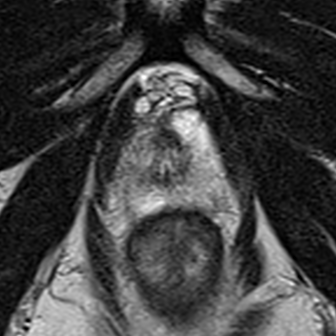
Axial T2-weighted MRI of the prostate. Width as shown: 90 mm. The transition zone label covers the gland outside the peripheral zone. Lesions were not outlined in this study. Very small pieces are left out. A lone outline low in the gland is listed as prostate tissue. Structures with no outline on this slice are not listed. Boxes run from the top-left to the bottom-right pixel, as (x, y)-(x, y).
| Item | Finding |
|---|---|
| Level | apex |
| Peripheral zone | box (113, 108)-(223, 215) |
| Transition zone (TZ) | box (146, 116)-(183, 183) |
| Gland size | 29 x 29 mm (transverse x anteroposterior) |
| Peripheral zone signal | hyperintense to the transition zone |